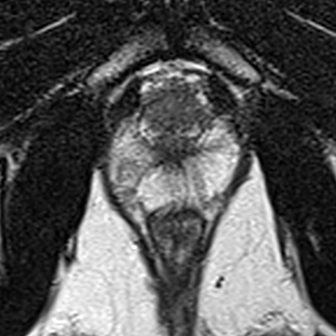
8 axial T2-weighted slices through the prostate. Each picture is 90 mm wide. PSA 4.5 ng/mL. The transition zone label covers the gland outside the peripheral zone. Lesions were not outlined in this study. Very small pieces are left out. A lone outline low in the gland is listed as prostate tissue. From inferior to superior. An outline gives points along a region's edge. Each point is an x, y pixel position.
Picture 1, apex. The transition zone is at outline 174,85 188,92 191,116 181,127 163,129 151,119 149,104 158,90.
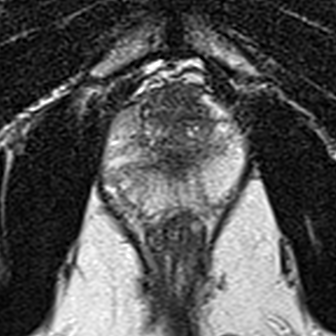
Picture 2, apex. The transition zone is at outline 168,84 191,87 210,116 208,150 189,168 161,163 148,143 146,106.
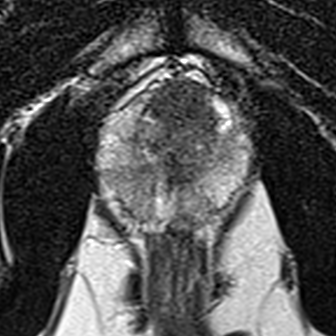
Picture 3, mid-gland. Transition zone: outline 168,82 197,84 215,109 215,150 195,177 163,175 141,141 143,105.
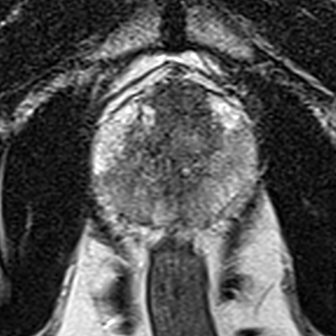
Picture 4, mid-gland. Position of the transition zone: outline 170,81 201,86 218,118 214,159 183,187 150,179 128,140 139,100.
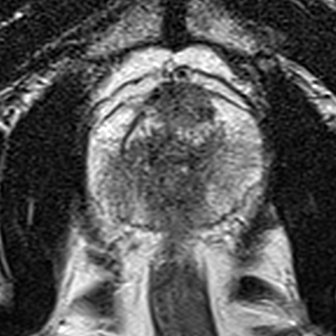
Picture 5, mid-gland. Position of the transition zone: outline 175,83 210,96 223,135 211,179 186,197 145,189 126,162 133,113.
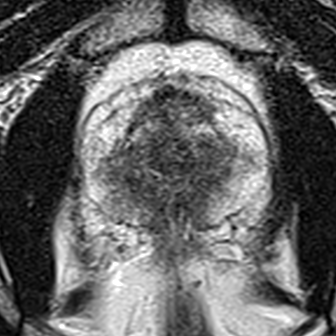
Picture 6, mid-gland. Position of the transition zone: outline 168,88 201,95 228,145 218,186 186,204 138,196 121,163 128,120.
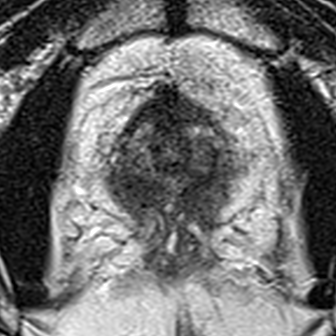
Picture 7, base. Position of the transition zone: outline 170,92 219,121 229,142 227,182 206,205 133,205 113,185 115,149 129,120.
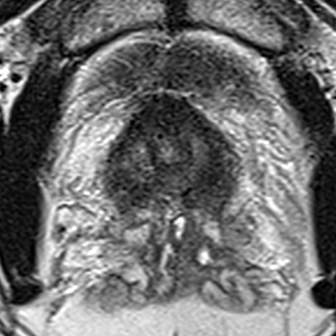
Picture 8, base. Position of the transition zone: outline 160,99 185,105 222,137 229,175 211,200 130,200 115,189 115,151.
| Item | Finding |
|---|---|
| Gland | 50 x 39 mm (transverse x anteroposterior) at its widest |
| Transition zone | about 40% of the outlined gland |